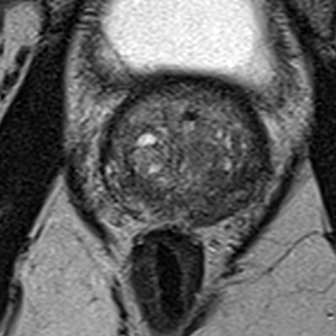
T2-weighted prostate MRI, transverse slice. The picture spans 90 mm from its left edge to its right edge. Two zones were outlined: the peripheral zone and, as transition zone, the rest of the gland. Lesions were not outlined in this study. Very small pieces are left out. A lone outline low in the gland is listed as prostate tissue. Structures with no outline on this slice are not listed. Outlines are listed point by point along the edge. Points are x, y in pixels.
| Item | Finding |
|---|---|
| Peripheral zone (PZ) | outline 109,143 118,164 128,174 154,188 173,193 214,191 237,177 257,154 258,161 248,193 222,219 198,221 179,214 146,216 135,212 115,194 106,169 |
| Transition zone (TZ) | outline 165,84 210,86 235,101 257,142 239,178 215,193 172,195 116,166 113,126 |
| Gland size | 41 x 36 mm (transverse x anteroposterior) |